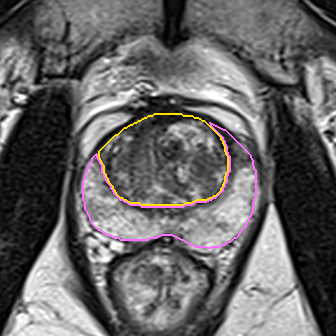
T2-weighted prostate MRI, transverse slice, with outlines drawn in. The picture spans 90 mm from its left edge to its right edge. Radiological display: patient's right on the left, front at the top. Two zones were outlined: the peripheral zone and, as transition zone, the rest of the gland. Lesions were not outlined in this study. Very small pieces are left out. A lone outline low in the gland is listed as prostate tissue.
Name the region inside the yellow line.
The transition zone.
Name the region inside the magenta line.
The peripheral zone.